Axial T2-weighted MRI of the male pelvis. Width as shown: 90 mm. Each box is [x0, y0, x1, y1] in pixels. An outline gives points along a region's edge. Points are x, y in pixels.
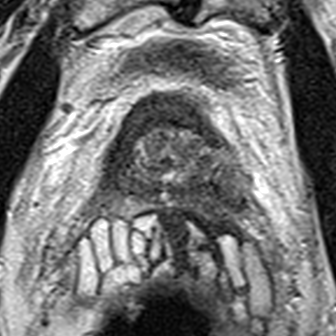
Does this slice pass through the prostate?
Yes.
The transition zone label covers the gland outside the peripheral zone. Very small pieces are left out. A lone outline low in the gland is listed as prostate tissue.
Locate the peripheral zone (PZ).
(230, 196).
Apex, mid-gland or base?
Base.
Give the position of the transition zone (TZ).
(173, 159).